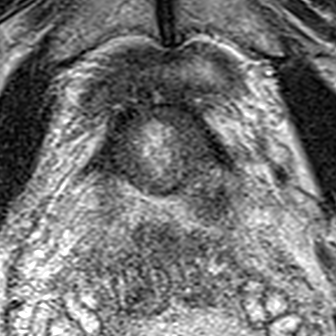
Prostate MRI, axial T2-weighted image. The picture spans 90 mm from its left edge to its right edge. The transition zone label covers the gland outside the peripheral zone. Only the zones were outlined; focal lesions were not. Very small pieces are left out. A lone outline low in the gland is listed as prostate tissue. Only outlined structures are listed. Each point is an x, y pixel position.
Findings: Position of the transition zone: (160, 148).